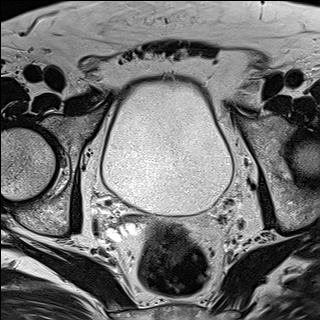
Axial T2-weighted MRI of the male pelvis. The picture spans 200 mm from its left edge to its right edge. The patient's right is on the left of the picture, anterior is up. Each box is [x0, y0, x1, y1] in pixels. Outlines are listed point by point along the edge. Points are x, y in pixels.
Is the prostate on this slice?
No. The slice is superior to the prostate base.